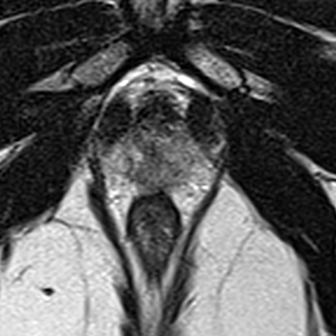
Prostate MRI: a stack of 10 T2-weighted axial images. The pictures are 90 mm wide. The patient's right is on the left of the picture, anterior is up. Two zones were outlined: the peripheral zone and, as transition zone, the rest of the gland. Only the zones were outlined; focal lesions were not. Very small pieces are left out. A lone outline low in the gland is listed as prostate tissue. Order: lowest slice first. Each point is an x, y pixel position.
Picture 1, apex. Peripheral zone (PZ): (154, 157).
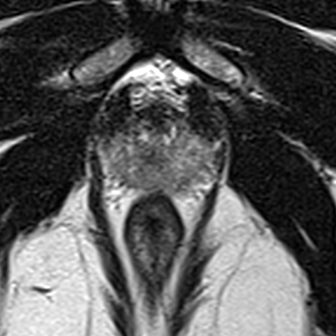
Picture 2, apex. Position of the transition zone (TZ): (154, 143).
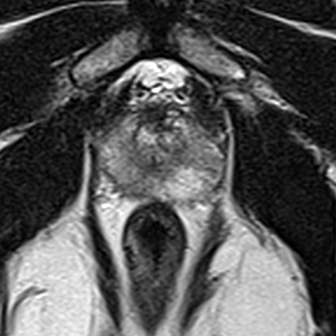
Picture 3, apex. The transition zone (TZ) is at (157, 149).
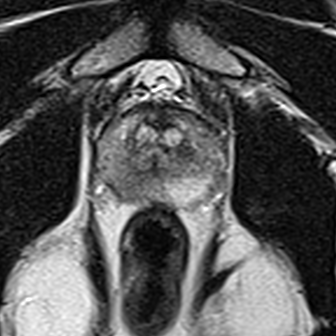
Picture 4, mid-gland. Position of the transition zone (TZ): (157, 149).
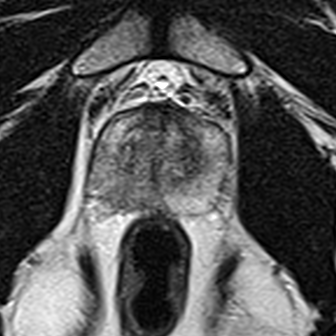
Picture 5, mid-gland. The transition zone (TZ) is at (159, 147).
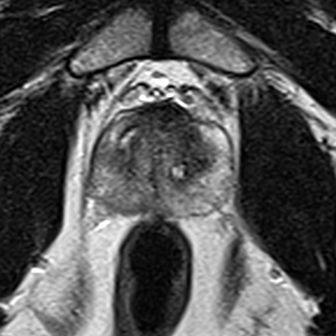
Picture 6, mid-gland. Transition zone (TZ): (159, 142).
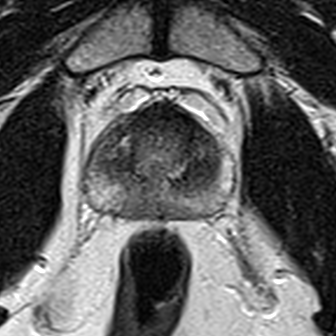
Picture 7, mid-gland. Transition zone (TZ): (163, 147).
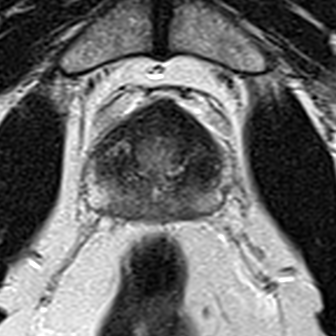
Picture 8. Transition zone (TZ): (161, 145).
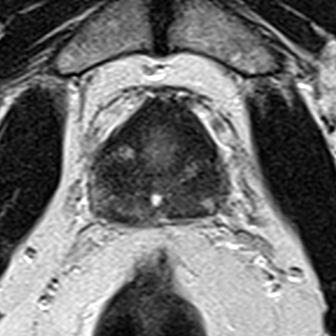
Picture 9. Transition zone (TZ): (164, 151).
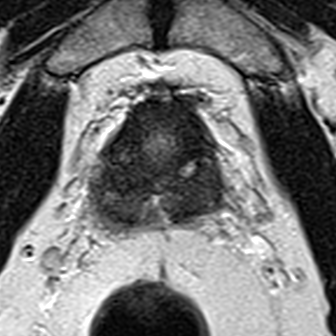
Picture 10. Transition zone (TZ): (161, 145).
At its widest the gland measures about 40 mm transverse by 31 mm anteroposterior. The transition zone accounts for about 45% of the outlined gland volume. The peripheral zone accounts for about 55% of the outlined gland volume.